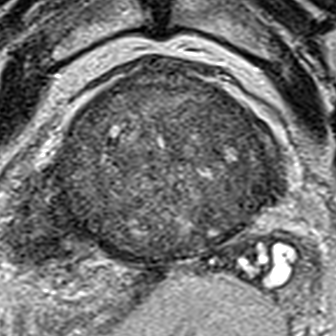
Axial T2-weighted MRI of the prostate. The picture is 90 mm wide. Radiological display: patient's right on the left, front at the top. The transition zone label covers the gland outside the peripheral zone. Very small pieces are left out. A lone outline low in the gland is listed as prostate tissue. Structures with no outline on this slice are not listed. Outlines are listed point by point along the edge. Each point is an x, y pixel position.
Findings: Position of the transition zone: outline 143,82 208,89 249,125 261,152 251,209 194,252 119,249 86,225 68,193 66,147 83,114.